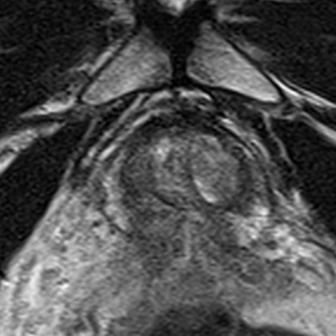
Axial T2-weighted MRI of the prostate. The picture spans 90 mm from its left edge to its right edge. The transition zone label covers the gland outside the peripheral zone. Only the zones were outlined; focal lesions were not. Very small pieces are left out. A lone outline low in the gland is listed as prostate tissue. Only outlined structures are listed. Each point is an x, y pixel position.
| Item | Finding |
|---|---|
| Level | mid-gland |
| Peripheral zone | (244, 223) |
| Transition zone | (175, 162) |
| Transition zone share | about 55% of the gland's area |